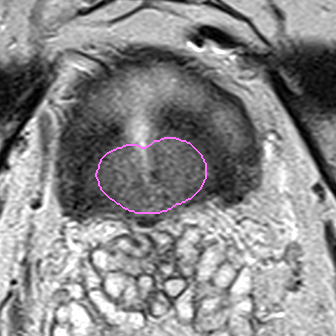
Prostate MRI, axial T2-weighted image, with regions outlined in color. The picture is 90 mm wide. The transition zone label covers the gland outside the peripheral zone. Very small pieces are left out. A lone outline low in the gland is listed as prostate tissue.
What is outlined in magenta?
The transition zone (TZ).